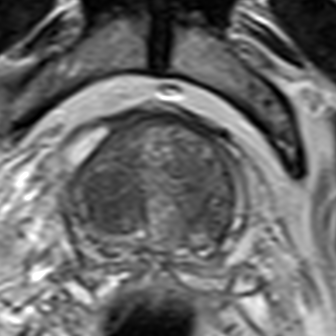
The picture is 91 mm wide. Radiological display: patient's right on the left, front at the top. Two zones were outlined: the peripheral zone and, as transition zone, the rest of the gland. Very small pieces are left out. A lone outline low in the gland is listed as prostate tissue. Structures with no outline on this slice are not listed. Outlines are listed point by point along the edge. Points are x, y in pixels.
Findings: Axial T2-weighted MRI of the prostate. The slice passes through the prostate at the mid-gland. Position of the peripheral zone: outline (105, 121) (111, 122) (112, 135) (77, 170) (73, 181) (76, 210) (101, 240) (120, 248) (140, 248) (144, 251) (164, 251) (184, 245) (205, 248) (216, 244) (231, 229) (235, 216) (235, 197) (231, 190) (225, 149) (238, 163) (245, 184) (245, 215) (238, 233) (220, 251) (194, 262) (168, 262) (161, 258) (129, 258) (122, 262) (110, 262) (88, 255) (70, 234) (59, 205) (59, 184) (70, 149) (87, 131). Transition zone (TZ): outline (137, 108) (178, 116) (225, 148) (237, 217) (218, 246) (119, 250) (75, 213) (75, 169) (111, 134) (113, 117). About 80% of the gland's area here is transition zone. The peripheral zone has higher T2 signal than the transition zone.